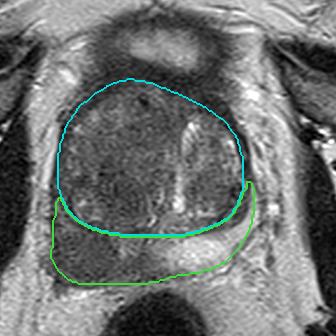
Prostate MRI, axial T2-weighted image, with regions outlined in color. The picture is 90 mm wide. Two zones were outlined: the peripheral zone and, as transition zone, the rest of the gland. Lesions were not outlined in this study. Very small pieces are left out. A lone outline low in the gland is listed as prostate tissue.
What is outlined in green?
The peripheral zone.
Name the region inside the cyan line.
The transition zone (TZ).
Level: mid-gland.